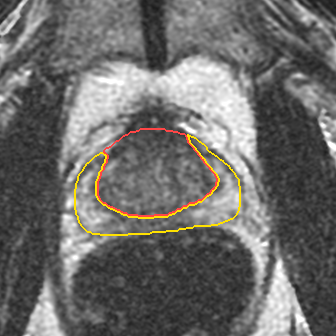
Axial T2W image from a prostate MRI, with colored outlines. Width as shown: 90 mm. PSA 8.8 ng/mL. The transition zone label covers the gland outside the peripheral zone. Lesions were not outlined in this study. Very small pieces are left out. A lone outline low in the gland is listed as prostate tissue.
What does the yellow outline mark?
The peripheral zone.
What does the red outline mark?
The transition zone (TZ).
The transition zone makes up about 55% of the gland's cross-section.